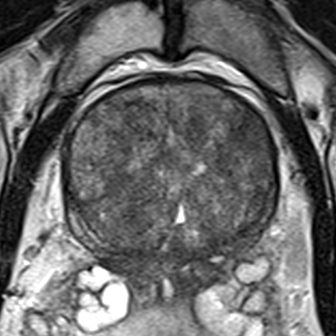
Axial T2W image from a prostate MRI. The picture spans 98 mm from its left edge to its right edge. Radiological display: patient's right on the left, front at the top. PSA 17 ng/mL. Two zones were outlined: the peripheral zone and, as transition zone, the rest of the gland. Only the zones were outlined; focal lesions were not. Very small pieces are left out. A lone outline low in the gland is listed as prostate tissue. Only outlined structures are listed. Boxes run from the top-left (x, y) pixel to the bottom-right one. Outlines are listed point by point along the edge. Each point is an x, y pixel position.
The slice passes through the prostate at the mid-gland. The peripheral zone (PZ) is at outline 72,208 83,217 94,235 108,247 141,258 182,258 182,266 167,269 160,267 149,271 113,268 77,238 68,220 68,209. The transition zone (TZ) is at box (66, 79) to (281, 258). The gland measures 63 mm transverse by 56 mm anteroposterior on this slice. About 95% of the gland's area here is transition zone.